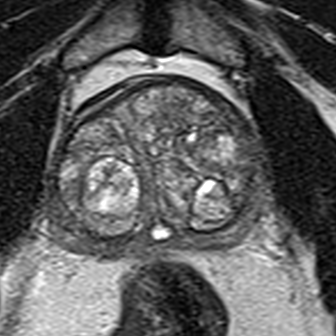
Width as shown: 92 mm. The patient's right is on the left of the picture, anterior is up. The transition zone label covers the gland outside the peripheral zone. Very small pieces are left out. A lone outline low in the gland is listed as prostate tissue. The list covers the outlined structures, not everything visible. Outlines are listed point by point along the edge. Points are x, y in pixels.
- Prostate MRI, axial T2-weighted image.
- Level: mid-gland.
- Position of the peripheral zone (PZ): outline (258, 169) (264, 180) (262, 206) (243, 239) (225, 248) (159, 248) (138, 255) (91, 253) (60, 236) (49, 215) (49, 204) (56, 193) (63, 210) (78, 225) (101, 237) (124, 239) (208, 235) (225, 228) (243, 213) (255, 194).
- Position of the transition zone: outline (144, 79) (204, 86) (248, 125) (259, 186) (227, 230) (109, 241) (61, 212) (52, 186) (61, 138) (97, 100).
- The gland measures 59 mm transverse by 48 mm anteroposterior on this slice.
- The transition zone makes up about 85% of the gland's cross-section.